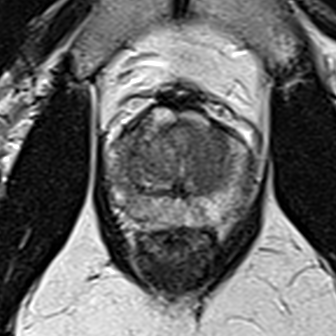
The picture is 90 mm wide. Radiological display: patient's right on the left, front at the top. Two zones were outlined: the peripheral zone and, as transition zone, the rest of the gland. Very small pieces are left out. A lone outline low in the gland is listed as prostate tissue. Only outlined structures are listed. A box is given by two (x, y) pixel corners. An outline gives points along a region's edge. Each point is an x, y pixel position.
{"study": "Axial T2W image from a prostate MRI", "level": "mid-gland", "peripheral zone": "outline (126, 137) (132, 141) (121, 159) (121, 176) (126, 186) (146, 201) (162, 201) (207, 190) (215, 194) (222, 190) (233, 181) (231, 154) (226, 145) (231, 139) (247, 153) (247, 175) (242, 192) (228, 213) (218, 220) (145, 224) (116, 205) (107, 188) (107, 160)", "transition zone": "box (121, 108)-(233, 201)", "peripheral zone signal": "hyperintense to the transition zone"}